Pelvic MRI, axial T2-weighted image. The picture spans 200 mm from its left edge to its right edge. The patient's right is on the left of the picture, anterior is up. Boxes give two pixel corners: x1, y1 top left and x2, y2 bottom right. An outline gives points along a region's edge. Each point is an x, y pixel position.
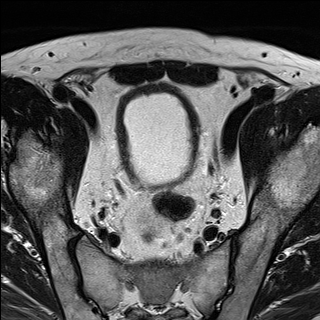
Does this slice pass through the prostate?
No. The slice lies above the base of the gland.